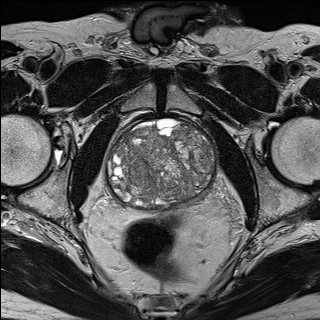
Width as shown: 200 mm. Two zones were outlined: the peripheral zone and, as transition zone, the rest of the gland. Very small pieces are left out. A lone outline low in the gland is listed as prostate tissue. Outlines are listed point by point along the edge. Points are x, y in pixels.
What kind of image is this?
Axial T2-weighted MRI of the prostate.
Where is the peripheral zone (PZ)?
Outline 213,182 209,191 204,195 202,199 195,204 190,206 174,208 170,210 163,210 162,211 144,211 143,210 134,209 129,205 130,205 142,205 143,206 158,206 159,205 178,203 190,199 200,194.
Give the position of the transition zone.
Outline 155,117 180,118 200,130 217,150 216,178 204,193 179,204 129,206 108,183 107,160 130,127.